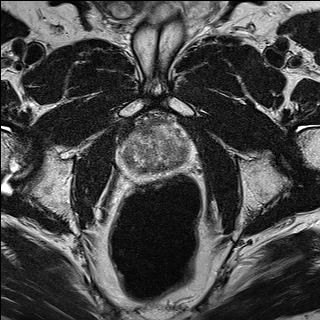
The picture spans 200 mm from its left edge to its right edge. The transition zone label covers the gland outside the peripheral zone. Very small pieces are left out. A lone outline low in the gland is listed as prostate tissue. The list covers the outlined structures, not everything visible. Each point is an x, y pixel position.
{"study": "Axial T2-weighted MRI of the prostate", "peripheral zone": "(136, 176)", "transition zone (TZ)": "(155, 146)", "peripheral zone signal": "hyperintense to the transition zone"}